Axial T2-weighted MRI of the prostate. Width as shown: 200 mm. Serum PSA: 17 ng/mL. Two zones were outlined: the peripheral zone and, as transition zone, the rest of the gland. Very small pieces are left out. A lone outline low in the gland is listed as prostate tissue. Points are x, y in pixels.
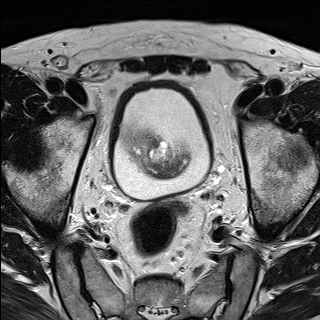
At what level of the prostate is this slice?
Base.
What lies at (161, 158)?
The transition zone.